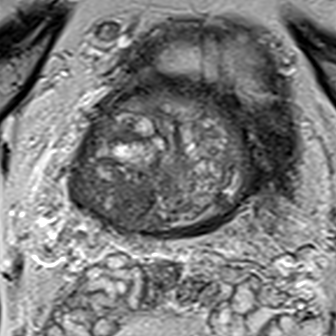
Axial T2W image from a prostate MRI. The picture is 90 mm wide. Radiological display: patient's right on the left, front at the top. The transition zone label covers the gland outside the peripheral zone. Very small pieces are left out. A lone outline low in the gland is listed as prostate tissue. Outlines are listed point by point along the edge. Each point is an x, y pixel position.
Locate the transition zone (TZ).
Outline (155, 84) (211, 96) (246, 144) (249, 183) (227, 217) (141, 233) (79, 205) (72, 177) (95, 121) (112, 98).